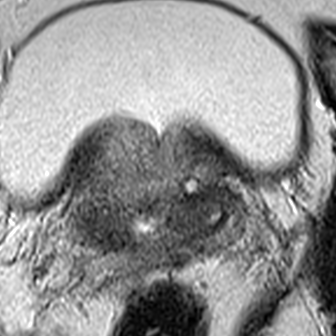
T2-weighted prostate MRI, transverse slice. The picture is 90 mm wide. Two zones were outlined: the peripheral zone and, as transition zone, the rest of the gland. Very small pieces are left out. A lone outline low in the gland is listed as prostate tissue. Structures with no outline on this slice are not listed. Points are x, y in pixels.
The slice passes through the prostate at the base. Position of the peripheral zone: (200, 221). Position of the transition zone (TZ): (128, 163). On this slice the prostate is 43 mm wide and 39 mm front to back. The transition zone makes up about 50% of the gland's cross-section.